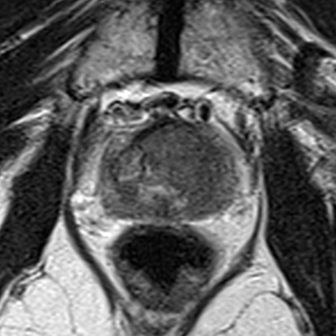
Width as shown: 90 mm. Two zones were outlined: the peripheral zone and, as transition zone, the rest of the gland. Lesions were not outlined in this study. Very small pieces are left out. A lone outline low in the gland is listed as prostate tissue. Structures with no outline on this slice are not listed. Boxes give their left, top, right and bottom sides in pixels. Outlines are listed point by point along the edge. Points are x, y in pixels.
{"study": "Axial T2W image from a prostate MRI", "level": "mid-gland", "peripheral zone (PZ)": "outline (190, 124) (220, 133) (229, 142) (236, 158) (236, 194) (231, 204) (220, 215) (208, 220) (176, 220) (156, 215) (145, 215) (132, 220) (113, 217) (101, 202) (101, 181) (108, 152) (120, 138) (129, 133) (137, 133) (138, 137) (120, 152) (111, 168) (113, 189) (123, 199) (147, 204) (188, 204) (203, 199) (213, 189) (220, 170) (218, 151) (208, 138)", "transition zone (TZ)": "box left=111, top=124, right=220, bottom=204", "transition zone share": "about 65% of the gland's area"}